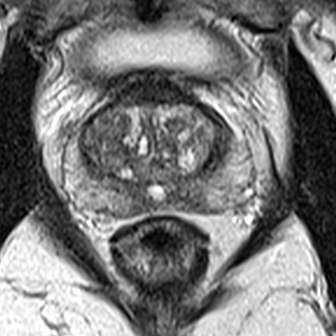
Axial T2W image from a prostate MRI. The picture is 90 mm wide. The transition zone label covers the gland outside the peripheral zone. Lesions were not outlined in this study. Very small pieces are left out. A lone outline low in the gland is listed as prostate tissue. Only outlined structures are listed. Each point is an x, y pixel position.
Findings: This slice is at the mid-gland. Position of the peripheral zone: (224, 184). Position of the transition zone (TZ): (152, 140). The transition zone makes up about 55% of the gland's cross-section.